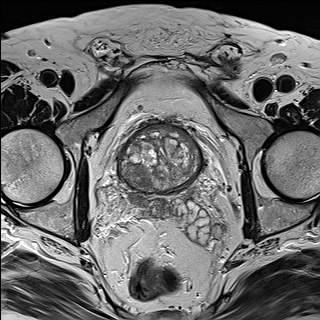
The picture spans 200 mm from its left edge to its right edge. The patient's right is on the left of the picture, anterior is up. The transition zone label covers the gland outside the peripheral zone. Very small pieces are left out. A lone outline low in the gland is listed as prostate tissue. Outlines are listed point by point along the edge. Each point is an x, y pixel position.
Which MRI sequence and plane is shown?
Prostate MRI, axial T2-weighted image.
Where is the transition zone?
Outline 162,123 180,127 194,139 201,154 201,167 195,179 174,190 139,191 128,185 119,172 121,151 139,131.